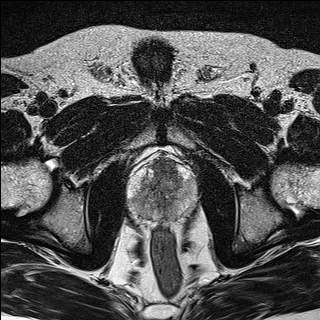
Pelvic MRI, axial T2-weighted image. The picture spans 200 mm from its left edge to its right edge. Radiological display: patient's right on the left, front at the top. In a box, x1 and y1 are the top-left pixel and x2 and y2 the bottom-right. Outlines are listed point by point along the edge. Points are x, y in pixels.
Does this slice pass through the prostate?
Yes.
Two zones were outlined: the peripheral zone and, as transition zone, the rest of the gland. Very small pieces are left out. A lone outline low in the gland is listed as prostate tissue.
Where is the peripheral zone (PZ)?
Outline 153,160 156,160 146,170 143,183 147,194 159,203 171,201 178,191 180,175 173,161 191,170 196,180 196,201 193,208 186,215 172,222 153,222 141,217 133,210 128,200 130,179 139,167.
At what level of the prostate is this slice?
Mid-gland.
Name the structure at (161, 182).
The transition zone.